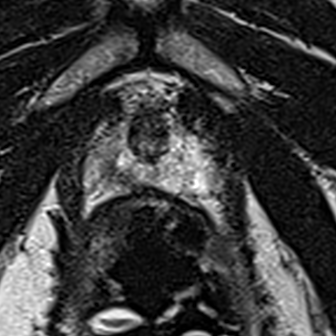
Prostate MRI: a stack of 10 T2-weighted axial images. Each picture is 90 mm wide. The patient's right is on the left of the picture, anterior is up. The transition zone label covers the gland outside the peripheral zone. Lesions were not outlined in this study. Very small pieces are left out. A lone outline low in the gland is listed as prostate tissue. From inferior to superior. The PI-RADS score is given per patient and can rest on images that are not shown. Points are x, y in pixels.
Picture 1, apex. Transition zone: (149, 136).
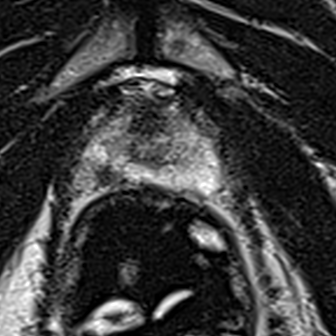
Picture 2, apex. Position of the transition zone: (151, 139).
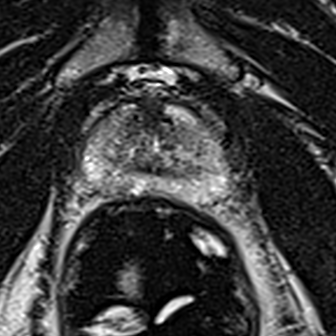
Picture 3, apex. Position of the transition zone: (149, 140).
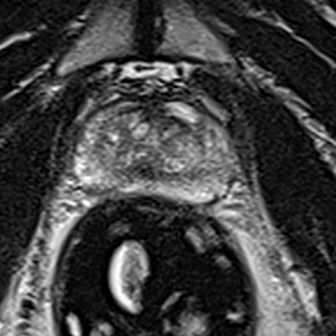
Picture 4, mid-gland. The transition zone is at (147, 143).
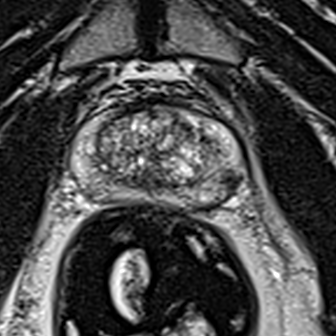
Picture 5, mid-gland. Transition zone: (150, 147).
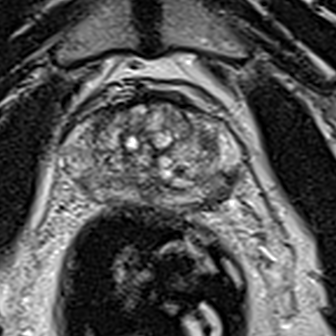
Picture 6, mid-gland. Transition zone: (150, 148).
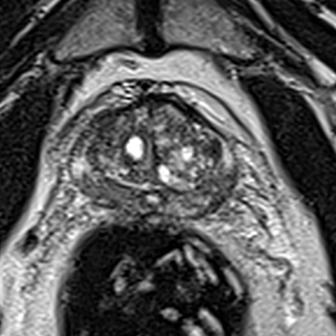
Picture 7, mid-gland. Transition zone: (153, 149).
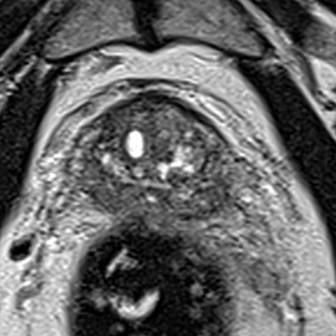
Picture 8, base. Position of the transition zone: (154, 149).
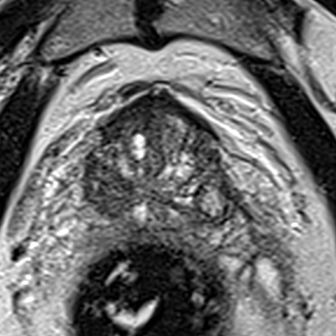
Picture 9, base. The transition zone is at (160, 151).
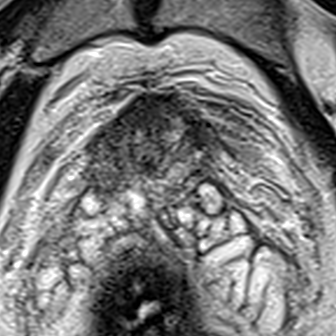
Picture 10, base. The transition zone is at (159, 149).
At its widest the gland measures about 47 mm transverse by 28 mm anteroposterior. The transition zone accounts for about 60% of the outlined gland volume. The peripheral zone accounts for about 40% of the outlined gland volume. Assessment category: PI-RADS 4 (clinically significant cancer likely).